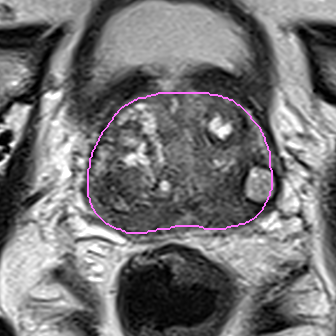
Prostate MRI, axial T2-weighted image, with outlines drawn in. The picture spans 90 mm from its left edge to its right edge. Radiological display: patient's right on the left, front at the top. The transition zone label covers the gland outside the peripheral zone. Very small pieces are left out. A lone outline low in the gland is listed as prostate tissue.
Magenta: the transition zone.